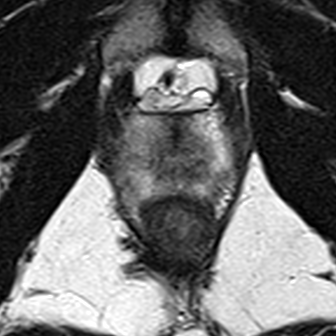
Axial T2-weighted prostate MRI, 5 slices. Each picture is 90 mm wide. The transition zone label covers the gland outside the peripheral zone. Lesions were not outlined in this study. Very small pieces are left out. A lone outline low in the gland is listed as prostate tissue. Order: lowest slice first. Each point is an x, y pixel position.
Picture 1, apex. Peripheral zone (PZ): (141, 135).
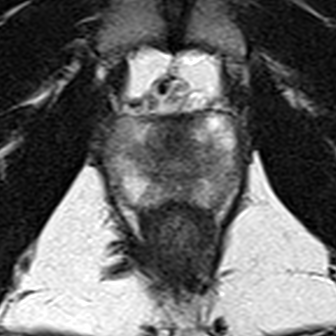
Picture 2, mid-gland. Position of the peripheral zone (PZ): (217, 131).
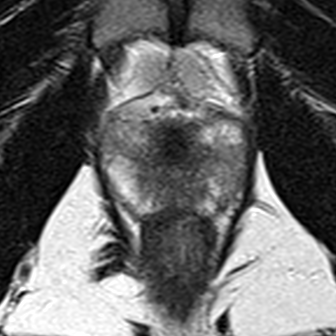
Picture 3, mid-gland. Peripheral zone (PZ): (223, 141).
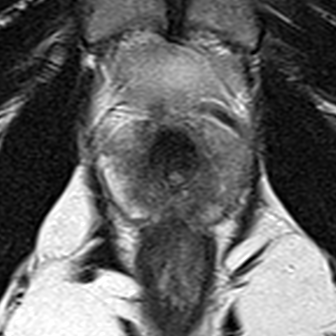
Picture 4, mid-gland. The peripheral zone (PZ) is at (211, 191).
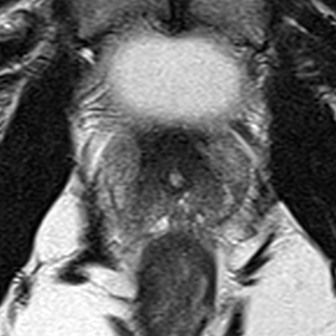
Picture 5. The peripheral zone (PZ) is at (219, 193).
- Largest cross-section on picture 3: 39 x 32 mm (transverse x anteroposterior).
- The transition zone accounts for about 30% of the outlined gland volume.
- The peripheral zone accounts for about 70% of the outlined gland volume.